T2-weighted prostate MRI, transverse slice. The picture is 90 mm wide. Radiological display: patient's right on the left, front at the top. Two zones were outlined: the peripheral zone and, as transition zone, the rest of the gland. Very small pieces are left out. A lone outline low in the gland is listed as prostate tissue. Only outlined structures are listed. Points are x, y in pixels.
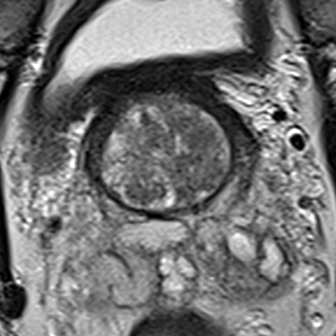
- The transition zone is at (162, 151).